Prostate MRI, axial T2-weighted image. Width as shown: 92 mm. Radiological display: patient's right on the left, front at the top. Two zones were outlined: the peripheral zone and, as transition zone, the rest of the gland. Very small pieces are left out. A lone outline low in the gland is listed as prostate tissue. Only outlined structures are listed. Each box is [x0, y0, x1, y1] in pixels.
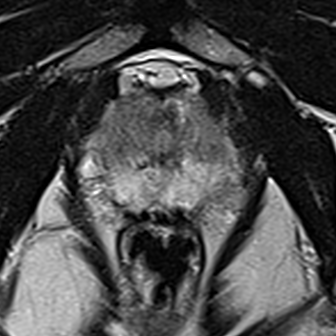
This slice is at the apex. Peripheral zone (PZ): box [89, 136, 233, 212]. The transition zone (TZ) is at box [92, 92, 231, 168]. The peripheral zone is hyperintense to the transition zone.